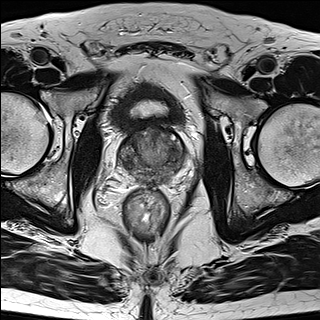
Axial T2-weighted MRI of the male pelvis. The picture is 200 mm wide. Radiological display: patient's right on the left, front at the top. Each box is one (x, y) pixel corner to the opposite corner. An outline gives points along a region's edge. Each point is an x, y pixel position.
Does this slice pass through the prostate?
Yes.
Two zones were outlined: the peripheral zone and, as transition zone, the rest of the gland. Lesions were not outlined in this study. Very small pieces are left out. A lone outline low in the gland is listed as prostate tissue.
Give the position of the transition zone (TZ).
Outline 146,127 172,132 182,141 187,154 174,177 146,183 124,169 118,159 125,144.
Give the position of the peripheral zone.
Outline 185,154 189,159 189,166 186,172 179,179 171,183 163,183 162,182 159,184 137,184 133,183 129,181 124,176 121,175 117,169 117,162 120,160 124,168 132,176 142,181 146,181 147,182 161,181 173,176 181,168 184,162.